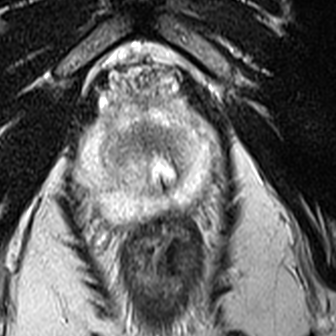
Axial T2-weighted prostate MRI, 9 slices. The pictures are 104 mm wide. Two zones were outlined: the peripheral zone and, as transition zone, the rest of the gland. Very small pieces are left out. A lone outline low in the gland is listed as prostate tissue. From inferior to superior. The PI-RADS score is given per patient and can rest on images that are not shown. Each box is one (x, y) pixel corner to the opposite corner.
Picture 1, apex. Transition zone (TZ): box (102, 101) to (193, 196).
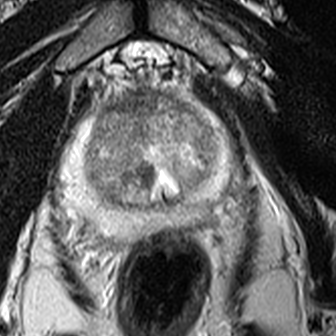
Picture 2, apex. Position of the transition zone (TZ): box (88, 87) to (213, 206).
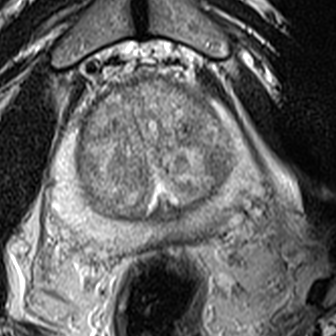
Picture 3, mid-gland. The transition zone (TZ) is at box (78, 79) to (237, 218).
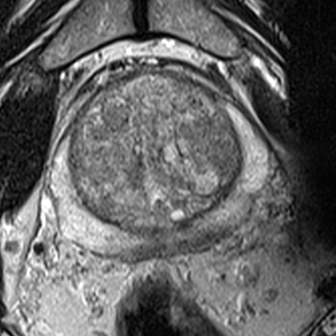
Picture 4, mid-gland. The transition zone (TZ) is at box (70, 73) to (239, 230).
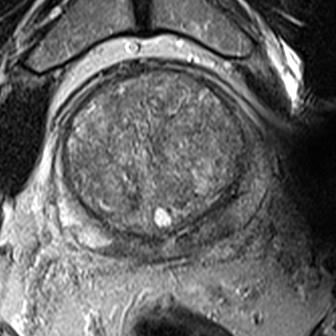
Picture 5, mid-gland. Transition zone (TZ): box (64, 69) to (245, 238).
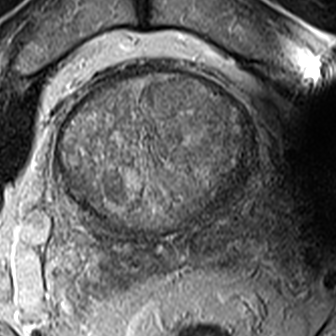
Picture 6. Position of the transition zone (TZ): box (56, 73) to (253, 238).
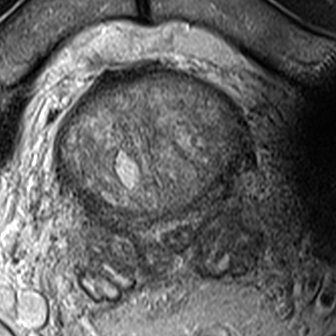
Picture 7. The transition zone (TZ) is at box (60, 71) to (239, 220).
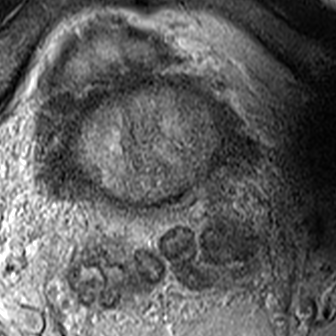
Picture 8, base. Position of the transition zone (TZ): box (72, 79) to (223, 208).
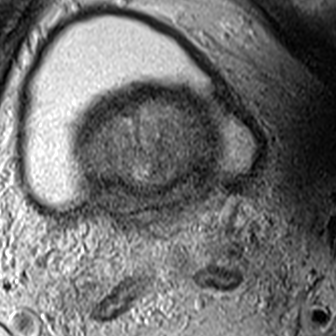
Picture 9, base. Position of the transition zone (TZ): box (84, 95) to (213, 192).
Largest cross-section: about 68 x 58 mm (transverse x anteroposterior). The transition zone accounts for about 80% of the outlined gland volume. Assessment category: PI-RADS 2 (clinically significant cancer unlikely).